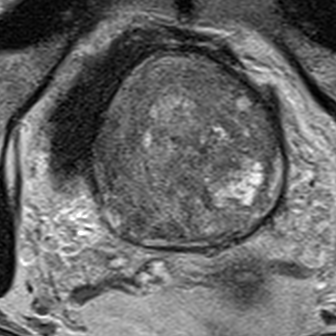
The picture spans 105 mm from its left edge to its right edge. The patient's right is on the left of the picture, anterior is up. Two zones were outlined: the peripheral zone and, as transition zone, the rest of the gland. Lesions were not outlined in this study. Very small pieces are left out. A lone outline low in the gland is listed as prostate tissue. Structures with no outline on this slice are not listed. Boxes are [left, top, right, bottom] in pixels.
{"study": "Axial T2W image from a prostate MRI", "transition zone": "box [91, 48, 285, 250]"}